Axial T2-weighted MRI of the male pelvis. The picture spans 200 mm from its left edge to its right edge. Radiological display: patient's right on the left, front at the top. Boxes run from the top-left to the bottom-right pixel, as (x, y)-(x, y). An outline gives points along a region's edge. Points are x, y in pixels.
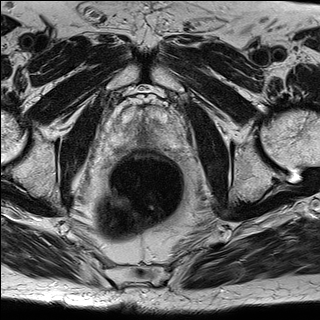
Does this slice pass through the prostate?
Yes.
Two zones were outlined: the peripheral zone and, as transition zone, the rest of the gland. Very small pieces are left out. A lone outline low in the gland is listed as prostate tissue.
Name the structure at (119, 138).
The peripheral zone (PZ).
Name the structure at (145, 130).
The transition zone.